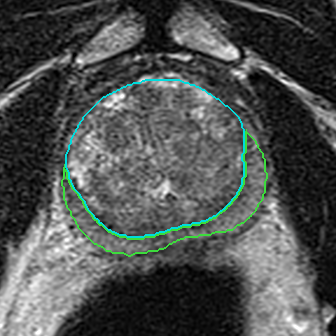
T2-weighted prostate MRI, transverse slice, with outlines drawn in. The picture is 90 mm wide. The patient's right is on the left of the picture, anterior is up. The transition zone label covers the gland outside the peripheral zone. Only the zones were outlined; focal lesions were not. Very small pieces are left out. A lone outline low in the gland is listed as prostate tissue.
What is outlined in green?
The peripheral zone.
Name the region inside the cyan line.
The transition zone (TZ).
The gland measures 56 mm transverse by 48 mm anteroposterior on this slice.